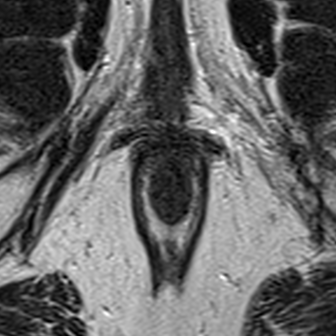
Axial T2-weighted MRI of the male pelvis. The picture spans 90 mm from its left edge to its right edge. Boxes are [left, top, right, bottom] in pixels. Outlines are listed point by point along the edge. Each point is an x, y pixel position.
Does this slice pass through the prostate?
This slice does not pass through the prostate. The slice lies below the apex of the gland.